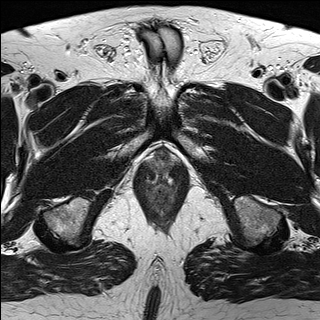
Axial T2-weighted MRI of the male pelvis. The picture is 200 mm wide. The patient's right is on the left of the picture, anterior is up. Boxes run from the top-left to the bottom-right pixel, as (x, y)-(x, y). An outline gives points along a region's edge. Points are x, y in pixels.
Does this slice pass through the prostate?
The prostate is not on this slice. The slice is inferior to the prostate apex.